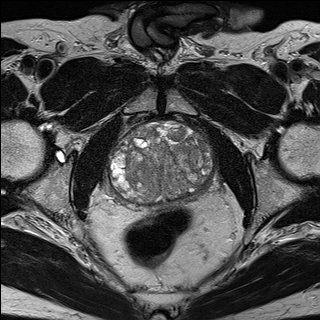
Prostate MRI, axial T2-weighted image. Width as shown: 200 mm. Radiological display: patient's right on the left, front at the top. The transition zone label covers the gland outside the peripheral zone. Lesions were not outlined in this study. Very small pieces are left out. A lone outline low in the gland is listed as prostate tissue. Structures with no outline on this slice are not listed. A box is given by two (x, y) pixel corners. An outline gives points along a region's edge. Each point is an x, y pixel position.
Position of the peripheral zone: outline (108, 164) (108, 175) (113, 187) (123, 198) (129, 202) (134, 203) (147, 203) (176, 199) (195, 192) (200, 189) (209, 179) (212, 174) (215, 165) (214, 181) (210, 189) (205, 193) (202, 198) (197, 201) (181, 204) (177, 206) (166, 207) (156, 211) (133, 211) (125, 207) (119, 200) (111, 195) (109, 192) (105, 183) (105, 169). Position of the transition zone (TZ): box (108, 119)-(214, 203). On this slice the prostate is 69 mm wide and 58 mm front to back.